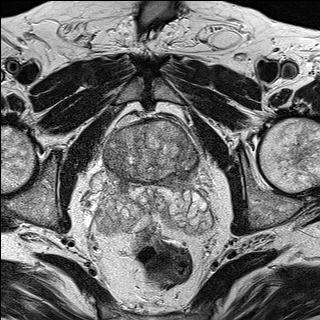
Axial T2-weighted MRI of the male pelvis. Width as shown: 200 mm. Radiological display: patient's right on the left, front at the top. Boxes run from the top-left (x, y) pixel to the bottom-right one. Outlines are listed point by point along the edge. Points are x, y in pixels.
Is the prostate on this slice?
Yes.
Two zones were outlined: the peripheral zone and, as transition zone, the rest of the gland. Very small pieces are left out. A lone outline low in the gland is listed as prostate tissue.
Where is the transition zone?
(149, 152).